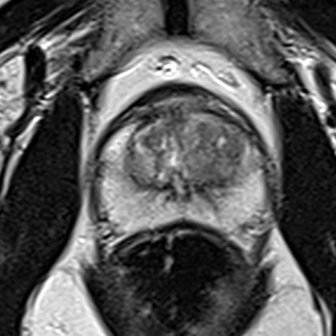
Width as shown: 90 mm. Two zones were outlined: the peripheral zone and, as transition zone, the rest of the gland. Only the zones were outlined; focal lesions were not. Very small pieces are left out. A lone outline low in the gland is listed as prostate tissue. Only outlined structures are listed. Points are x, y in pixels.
Axial T2W image from a prostate MRI. This slice is at the mid-gland. Peripheral zone: (226, 206). Position of the transition zone (TZ): (174, 153). The peripheral zone has higher T2 signal than the transition zone.